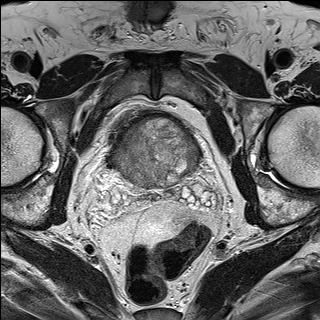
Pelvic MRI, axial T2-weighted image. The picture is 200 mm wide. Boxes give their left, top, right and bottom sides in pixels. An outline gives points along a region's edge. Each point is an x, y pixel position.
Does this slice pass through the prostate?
Yes.
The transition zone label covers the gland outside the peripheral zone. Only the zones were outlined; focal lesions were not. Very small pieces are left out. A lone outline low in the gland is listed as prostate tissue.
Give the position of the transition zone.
(156, 150).